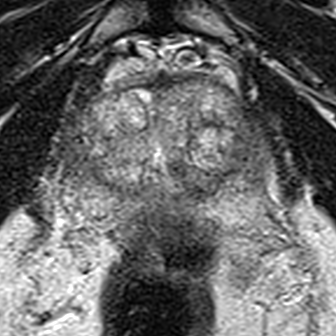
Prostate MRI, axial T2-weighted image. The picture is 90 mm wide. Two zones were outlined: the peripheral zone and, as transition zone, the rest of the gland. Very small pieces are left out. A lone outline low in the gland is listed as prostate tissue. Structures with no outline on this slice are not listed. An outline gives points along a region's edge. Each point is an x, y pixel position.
{"peripheral zone": "outline (248, 128) (252, 128) (259, 142) (261, 157) (257, 178) (242, 200) (218, 214) (179, 214) (152, 218) (106, 216) (90, 207) (75, 185) (73, 170) (75, 156) (79, 154) (94, 180) (114, 190) (124, 193) (189, 193) (212, 185) (226, 171)", "transition zone (TZ)": "outline (176, 80) (219, 82) (243, 103) (251, 126) (226, 172) (190, 194) (123, 194) (96, 183) (76, 152) (87, 111) (113, 89)"}